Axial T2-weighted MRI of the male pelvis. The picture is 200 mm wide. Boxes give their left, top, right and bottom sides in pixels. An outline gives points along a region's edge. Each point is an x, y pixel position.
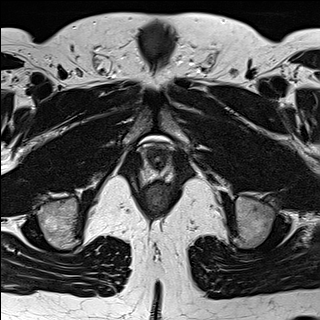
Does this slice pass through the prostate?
The prostate is not on this slice. The slice is inferior to the prostate apex.